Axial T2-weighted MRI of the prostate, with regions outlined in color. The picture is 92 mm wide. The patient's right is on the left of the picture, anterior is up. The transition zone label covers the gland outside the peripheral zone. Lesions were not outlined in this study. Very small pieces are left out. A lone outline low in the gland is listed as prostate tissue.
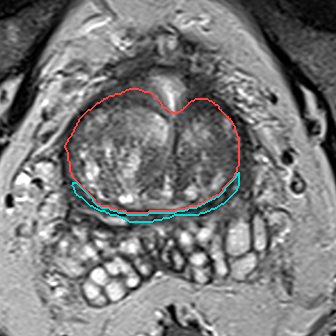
Outlines: The cyan line outlines the peripheral zone. Red: the transition zone.
Level: base. On this slice the prostate is 48 mm wide and 37 mm front to back. About 90% of the gland's area here is transition zone.